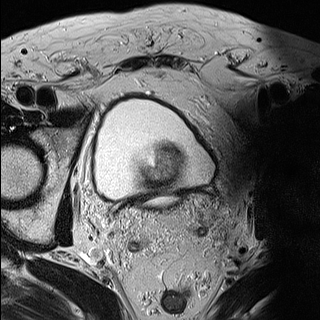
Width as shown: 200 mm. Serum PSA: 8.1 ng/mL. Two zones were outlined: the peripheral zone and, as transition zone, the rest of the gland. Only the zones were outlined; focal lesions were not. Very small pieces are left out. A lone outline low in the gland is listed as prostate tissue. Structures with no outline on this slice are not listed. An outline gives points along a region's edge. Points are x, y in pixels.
Findings: T2-weighted prostate MRI, transverse slice. The slice passes through the prostate at the base. The transition zone (TZ) is at outline 158,151 172,156 175,172 168,180 152,181 145,177 145,169 157,166.